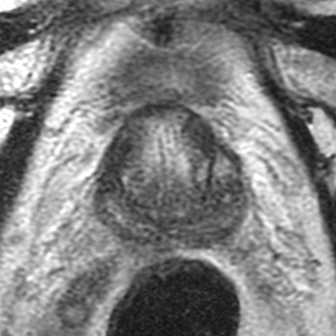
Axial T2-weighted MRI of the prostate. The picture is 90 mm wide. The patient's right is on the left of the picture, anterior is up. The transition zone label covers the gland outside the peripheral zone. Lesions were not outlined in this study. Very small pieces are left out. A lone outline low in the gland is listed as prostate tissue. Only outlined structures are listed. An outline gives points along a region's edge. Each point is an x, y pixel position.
- Peripheral zone: outline 221,142 243,179 243,211 224,238 206,246 163,247 122,238 96,217 93,192 101,173 116,195 146,218 162,220 195,212 208,196.
- Transition zone (TZ): outline 158,105 186,106 222,141 209,197 196,213 162,222 128,208 102,174 130,118.
- On this slice the prostate is 40 mm wide and 38 mm front to back.